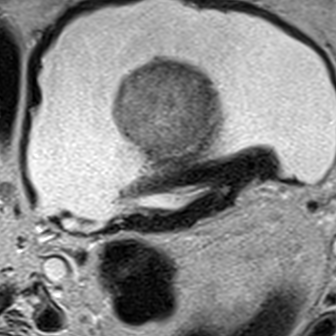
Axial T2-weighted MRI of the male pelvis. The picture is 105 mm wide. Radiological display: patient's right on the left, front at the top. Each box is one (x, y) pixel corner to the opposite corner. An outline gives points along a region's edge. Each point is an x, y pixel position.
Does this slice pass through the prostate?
Yes.
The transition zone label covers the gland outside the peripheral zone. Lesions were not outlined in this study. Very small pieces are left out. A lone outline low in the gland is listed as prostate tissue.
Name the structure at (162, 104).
The transition zone.
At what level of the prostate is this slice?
Base.